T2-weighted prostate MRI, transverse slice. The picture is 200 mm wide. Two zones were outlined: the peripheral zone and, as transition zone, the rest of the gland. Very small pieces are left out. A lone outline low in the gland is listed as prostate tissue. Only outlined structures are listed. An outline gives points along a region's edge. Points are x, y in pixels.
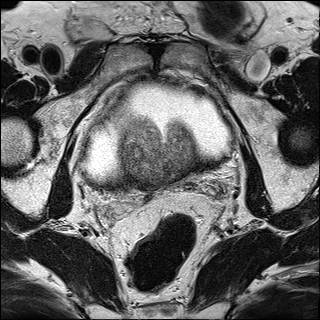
Findings: Level: base. Position of the transition zone (TZ): outline (139, 123) (155, 127) (164, 143) (173, 127) (182, 126) (188, 132) (194, 157) (183, 176) (169, 184) (147, 183) (129, 171) (123, 161) (124, 138).